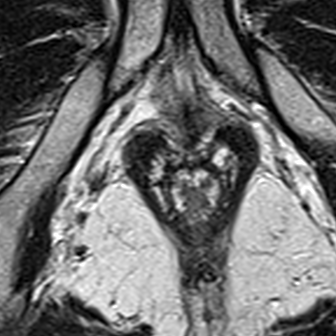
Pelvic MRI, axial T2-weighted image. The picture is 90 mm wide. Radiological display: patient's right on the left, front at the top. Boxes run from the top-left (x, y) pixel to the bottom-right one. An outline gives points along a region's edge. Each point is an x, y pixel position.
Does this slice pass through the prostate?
No. The slice is inferior to the prostate apex.